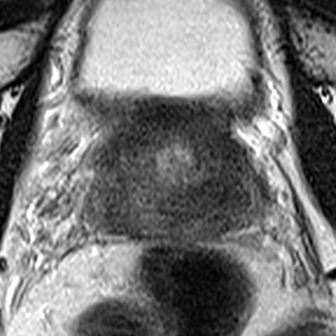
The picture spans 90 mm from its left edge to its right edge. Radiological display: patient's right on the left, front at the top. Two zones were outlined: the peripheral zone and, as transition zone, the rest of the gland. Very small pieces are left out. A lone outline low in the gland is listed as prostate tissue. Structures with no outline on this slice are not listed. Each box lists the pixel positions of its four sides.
Prostate MRI, axial T2-weighted image. Level: base. The transition zone (TZ) is at box left=107, top=108, right=252, bottom=225.